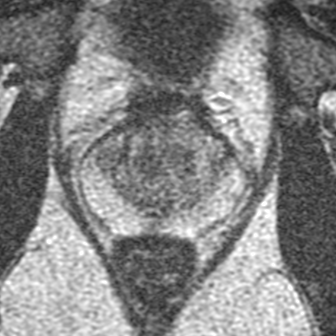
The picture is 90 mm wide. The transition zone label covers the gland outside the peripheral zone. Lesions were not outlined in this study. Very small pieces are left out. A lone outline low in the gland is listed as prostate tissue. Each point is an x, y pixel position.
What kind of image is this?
Axial T2W image from a prostate MRI.
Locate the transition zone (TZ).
(161, 159).
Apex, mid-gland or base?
Mid-gland.
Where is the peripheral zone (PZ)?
(97, 196).